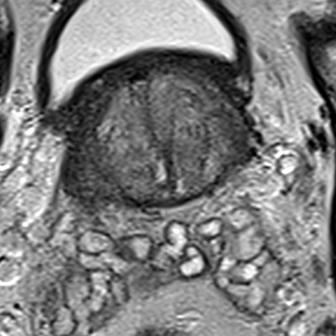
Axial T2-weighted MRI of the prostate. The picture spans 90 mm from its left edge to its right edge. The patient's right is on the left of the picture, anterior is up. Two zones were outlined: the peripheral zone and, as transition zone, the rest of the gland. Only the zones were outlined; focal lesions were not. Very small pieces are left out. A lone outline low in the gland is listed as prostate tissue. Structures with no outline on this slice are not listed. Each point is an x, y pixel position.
Findings: Transition zone (TZ): (160, 133).